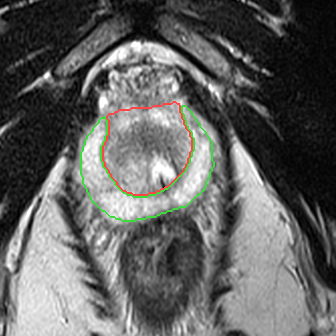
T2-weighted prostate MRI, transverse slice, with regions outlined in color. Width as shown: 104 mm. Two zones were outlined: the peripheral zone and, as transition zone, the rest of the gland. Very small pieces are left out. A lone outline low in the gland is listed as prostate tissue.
Outlined in green: the peripheral zone (PZ). The red line outlines the transition zone.
Level: apex.